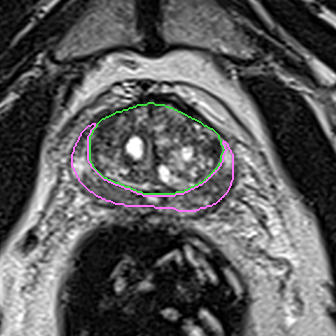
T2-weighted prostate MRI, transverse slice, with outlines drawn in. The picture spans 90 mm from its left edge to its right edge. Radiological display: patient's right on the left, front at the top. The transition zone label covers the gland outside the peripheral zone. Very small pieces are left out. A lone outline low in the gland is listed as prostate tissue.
Outlined in magenta: the peripheral zone (PZ). Green: the transition zone (TZ).
This slice is at the mid-gland.